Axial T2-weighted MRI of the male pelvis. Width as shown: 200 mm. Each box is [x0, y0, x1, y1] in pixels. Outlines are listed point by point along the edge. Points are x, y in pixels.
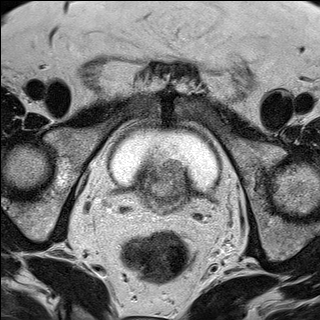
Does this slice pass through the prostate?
Yes.
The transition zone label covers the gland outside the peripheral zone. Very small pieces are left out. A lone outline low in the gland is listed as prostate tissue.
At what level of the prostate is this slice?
Base.
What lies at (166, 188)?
The transition zone (TZ).